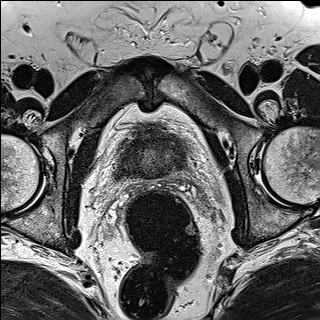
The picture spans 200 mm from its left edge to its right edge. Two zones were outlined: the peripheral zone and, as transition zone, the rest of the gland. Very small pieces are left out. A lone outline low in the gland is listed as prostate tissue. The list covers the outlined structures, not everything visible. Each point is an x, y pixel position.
T2-weighted prostate MRI, transverse slice. The slice passes through the prostate at the base. Position of the transition zone (TZ): (154, 154).